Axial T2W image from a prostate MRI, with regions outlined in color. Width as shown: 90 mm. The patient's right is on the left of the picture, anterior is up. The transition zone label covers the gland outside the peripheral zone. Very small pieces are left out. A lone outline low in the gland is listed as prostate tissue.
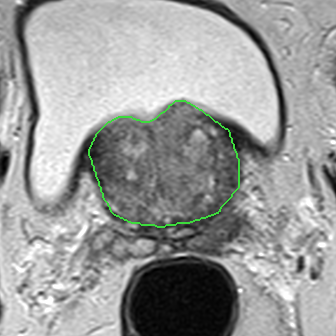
Outlined in green: the transition zone (TZ).